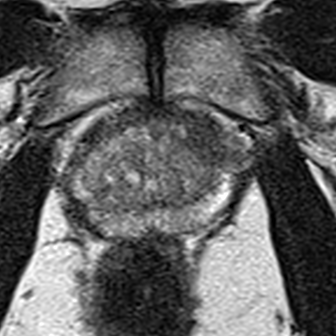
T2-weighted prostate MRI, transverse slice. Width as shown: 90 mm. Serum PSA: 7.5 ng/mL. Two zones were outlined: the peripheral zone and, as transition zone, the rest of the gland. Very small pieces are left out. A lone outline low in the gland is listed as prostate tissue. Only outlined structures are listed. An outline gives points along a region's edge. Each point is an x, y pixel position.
{"peripheral zone (PZ)": "outline 81,156 92,191 102,201 129,211 151,206 159,209 200,197 220,179 229,165 232,184 222,208 187,232 113,237 94,227 75,204 73,172", "transition zone": "outline 125,116 205,128 229,158 221,181 202,199 159,211 100,203 79,153 99,128", "gland size": "43 x 32 mm (transverse x anteroposterior)", "transition zone share": "about 70% of the gland's area"}